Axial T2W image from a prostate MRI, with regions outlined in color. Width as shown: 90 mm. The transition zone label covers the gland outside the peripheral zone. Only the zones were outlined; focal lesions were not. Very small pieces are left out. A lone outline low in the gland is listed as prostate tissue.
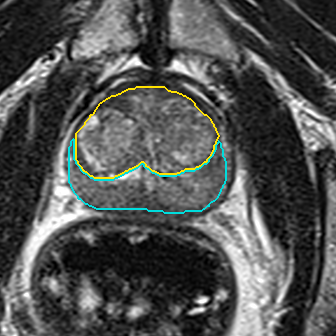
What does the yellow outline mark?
The transition zone.
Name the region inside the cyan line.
The peripheral zone.
This slice is at the mid-gland. The gland measures 43 mm transverse by 34 mm anteroposterior on this slice.